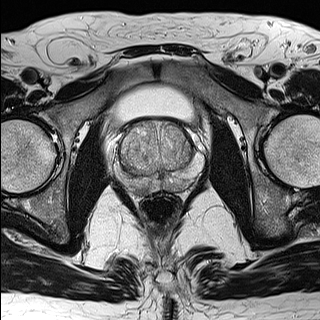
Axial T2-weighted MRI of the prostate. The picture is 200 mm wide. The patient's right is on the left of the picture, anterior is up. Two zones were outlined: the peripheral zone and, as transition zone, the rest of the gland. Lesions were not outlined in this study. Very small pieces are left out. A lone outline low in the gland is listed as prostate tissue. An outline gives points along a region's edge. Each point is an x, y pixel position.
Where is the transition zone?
Outline 146,121 172,122 183,129 197,149 187,167 147,176 131,175 122,169 118,146 132,126.
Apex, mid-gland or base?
Mid-gland.
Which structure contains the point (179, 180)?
The peripheral zone.